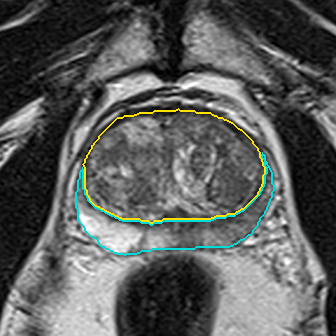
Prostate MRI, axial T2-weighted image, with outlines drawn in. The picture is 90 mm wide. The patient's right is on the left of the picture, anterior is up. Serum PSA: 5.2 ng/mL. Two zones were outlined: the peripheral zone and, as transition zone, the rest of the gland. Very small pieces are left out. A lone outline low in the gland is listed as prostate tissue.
Outlines: Outlined in cyan: the peripheral zone (PZ). Yellow: the transition zone.
Level: mid-gland. The gland measures 54 mm transverse by 40 mm anteroposterior on this slice.